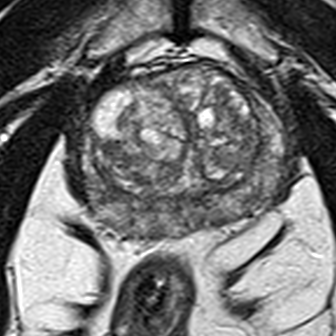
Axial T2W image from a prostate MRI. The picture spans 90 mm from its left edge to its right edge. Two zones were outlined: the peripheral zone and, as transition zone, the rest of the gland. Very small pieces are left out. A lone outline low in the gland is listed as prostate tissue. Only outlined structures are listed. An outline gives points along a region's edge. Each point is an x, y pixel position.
Findings: This slice is at the mid-gland. The peripheral zone (PZ) is at outline 249,90 269,106 286,145 278,183 258,210 226,225 157,236 119,232 97,215 80,174 84,129 104,177 119,192 136,199 188,199 240,180 253,165 260,151 260,122. Transition zone: outline 175,65 210,65 249,89 262,152 228,188 189,200 135,200 103,179 85,117 109,87.